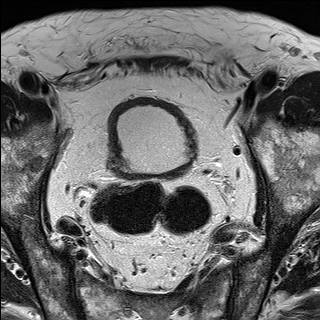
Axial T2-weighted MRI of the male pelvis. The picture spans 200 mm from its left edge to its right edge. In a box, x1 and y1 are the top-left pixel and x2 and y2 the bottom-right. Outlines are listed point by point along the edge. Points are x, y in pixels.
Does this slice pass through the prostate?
The prostate is not on this slice. The slice lies above the base of the gland.